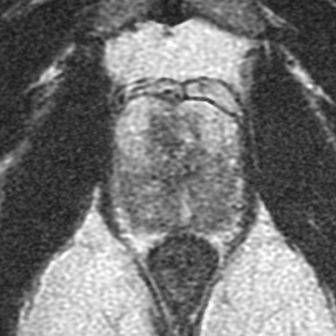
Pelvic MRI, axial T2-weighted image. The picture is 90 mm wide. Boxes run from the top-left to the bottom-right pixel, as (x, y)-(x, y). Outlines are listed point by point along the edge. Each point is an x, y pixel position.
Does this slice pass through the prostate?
Yes.
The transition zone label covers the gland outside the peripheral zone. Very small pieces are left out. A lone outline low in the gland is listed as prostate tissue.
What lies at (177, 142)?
The transition zone.
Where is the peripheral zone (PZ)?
(207, 200).